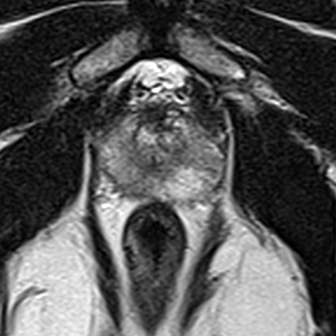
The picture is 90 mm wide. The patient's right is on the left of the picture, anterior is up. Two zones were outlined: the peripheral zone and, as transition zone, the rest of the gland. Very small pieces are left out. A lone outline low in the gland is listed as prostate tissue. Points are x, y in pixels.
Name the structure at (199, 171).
The peripheral zone (PZ).
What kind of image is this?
Axial T2W image from a prostate MRI.
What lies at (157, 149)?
The transition zone.